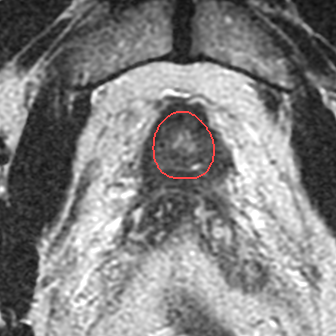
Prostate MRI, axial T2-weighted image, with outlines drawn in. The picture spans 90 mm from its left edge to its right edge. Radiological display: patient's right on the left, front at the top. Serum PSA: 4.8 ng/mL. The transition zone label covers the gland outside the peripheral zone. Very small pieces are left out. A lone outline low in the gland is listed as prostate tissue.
The red line outlines the transition zone.